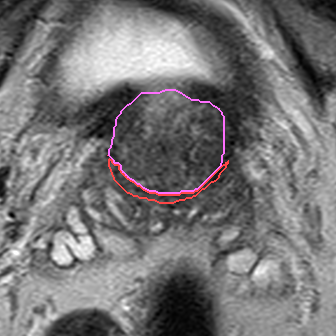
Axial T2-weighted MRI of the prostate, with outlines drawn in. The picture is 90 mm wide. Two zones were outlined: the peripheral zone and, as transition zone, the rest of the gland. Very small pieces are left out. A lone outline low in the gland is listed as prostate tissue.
Outlined in red: the peripheral zone (PZ). Outlined in magenta: the transition zone.
Level: base. About 90% of the gland's area here is transition zone.